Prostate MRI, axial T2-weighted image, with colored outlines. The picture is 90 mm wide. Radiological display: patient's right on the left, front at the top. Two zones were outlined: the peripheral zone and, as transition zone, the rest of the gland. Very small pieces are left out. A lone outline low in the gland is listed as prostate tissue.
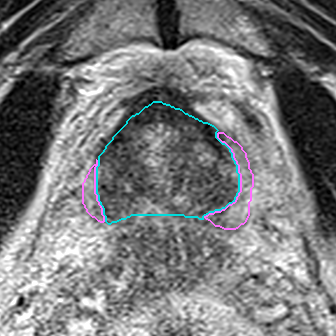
{"magenta": "peripheral zone (PZ)", "cyan": "transition zone"}